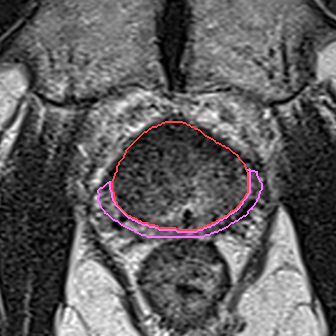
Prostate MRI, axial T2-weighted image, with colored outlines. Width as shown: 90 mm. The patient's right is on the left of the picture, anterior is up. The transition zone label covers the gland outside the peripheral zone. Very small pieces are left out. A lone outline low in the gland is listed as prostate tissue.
- The magenta line outlines the peripheral zone.
- Red: the transition zone.
The gland measures 44 mm transverse by 31 mm anteroposterior on this slice.